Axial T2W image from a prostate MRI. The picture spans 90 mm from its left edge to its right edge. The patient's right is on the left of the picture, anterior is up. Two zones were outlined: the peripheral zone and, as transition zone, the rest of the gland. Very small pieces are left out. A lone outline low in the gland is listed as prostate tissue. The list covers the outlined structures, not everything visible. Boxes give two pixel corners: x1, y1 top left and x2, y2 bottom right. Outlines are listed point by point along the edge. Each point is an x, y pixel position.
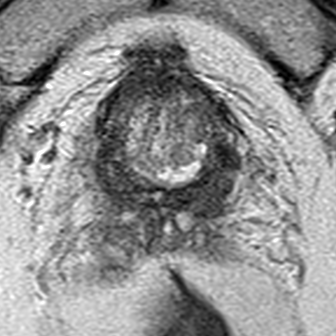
The peripheral zone is at outline 154,72 204,82 238,143 228,192 194,212 123,202 99,163 110,98, except outline 157,82 192,84 219,119 214,164 177,188 133,173 110,135 115,104. The transition zone is at box x1=112 y1=84 x2=217 y2=186. The transition zone makes up about 60% of the gland's cross-section.